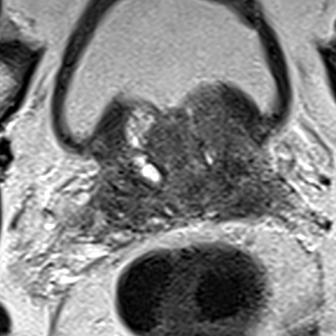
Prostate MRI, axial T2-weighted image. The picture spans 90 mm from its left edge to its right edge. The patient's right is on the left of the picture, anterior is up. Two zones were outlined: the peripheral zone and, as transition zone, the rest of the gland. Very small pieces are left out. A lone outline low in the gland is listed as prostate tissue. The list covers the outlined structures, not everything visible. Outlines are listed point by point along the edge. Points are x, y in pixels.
Findings: Level: base. The transition zone is at outline (199, 96) (221, 98) (242, 117) (251, 140) (246, 183) (202, 217) (151, 217) (129, 207) (107, 176) (116, 119) (138, 107) (171, 117).